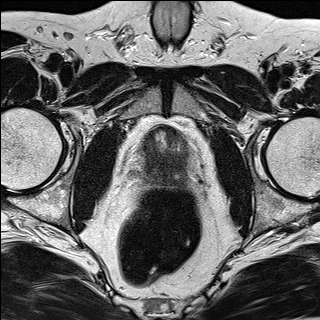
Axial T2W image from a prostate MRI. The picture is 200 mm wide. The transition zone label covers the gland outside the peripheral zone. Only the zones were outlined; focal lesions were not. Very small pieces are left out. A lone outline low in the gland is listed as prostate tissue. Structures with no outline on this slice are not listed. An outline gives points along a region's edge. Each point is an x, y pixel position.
{"peripheral zone": "outline 140,144 141,152 148,163 153,167 161,169 183,166 188,157 188,144 194,148 200,158 201,167 197,180 192,185 185,187 146,187 136,185 125,175 123,164 128,155", "transition zone": "outline 160,126 175,130 189,143 185,167 155,169 142,157 140,143", "gland size": "49 x 38 mm (transverse x anteroposterior)", "peripheral zone signal": "hyperintense to the transition zone"}